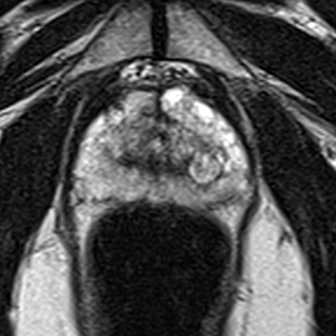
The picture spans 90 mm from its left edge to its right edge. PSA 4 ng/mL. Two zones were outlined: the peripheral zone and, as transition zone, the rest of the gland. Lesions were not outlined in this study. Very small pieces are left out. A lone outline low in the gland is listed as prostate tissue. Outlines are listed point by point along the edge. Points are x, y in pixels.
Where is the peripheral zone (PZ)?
Outline 147,86 190,88 227,117 251,161 243,196 225,207 174,207 72,195 81,134 105,107, leaving out outline 149,111 181,123 208,146 188,160 182,176 137,172 118,158 116,136.
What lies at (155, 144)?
The transition zone.
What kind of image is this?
Prostate MRI, axial T2-weighted image.